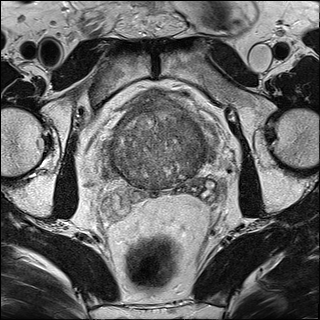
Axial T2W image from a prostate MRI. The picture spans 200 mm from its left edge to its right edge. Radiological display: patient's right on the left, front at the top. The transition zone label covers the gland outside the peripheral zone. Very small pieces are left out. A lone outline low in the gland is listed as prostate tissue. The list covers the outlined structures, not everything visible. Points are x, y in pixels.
{"transition zone": "(158, 146)"}